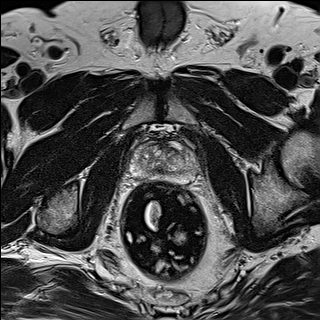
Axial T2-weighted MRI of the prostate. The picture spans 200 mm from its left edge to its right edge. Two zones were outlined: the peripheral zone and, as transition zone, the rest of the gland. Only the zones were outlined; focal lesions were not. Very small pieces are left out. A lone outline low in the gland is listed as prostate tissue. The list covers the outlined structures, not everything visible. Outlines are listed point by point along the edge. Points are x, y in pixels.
{"level": "mid-gland", "peripheral zone (PZ)": "outline 151,141 160,141 147,148 140,157 139,162 143,169 156,175 180,176 186,170 187,162 183,155 167,141 171,141 186,148 196,157 198,171 195,178 185,184 172,184 136,178 130,169 130,158 139,146", "transition zone (TZ)": "outline 158,142 168,142 185,157 186,171 181,176 155,175 141,168 139,159 144,150", "gland size": "43 x 27 mm (transverse x anteroposterior)", "peripheral zone signal": "hyperintense to the transition zone"}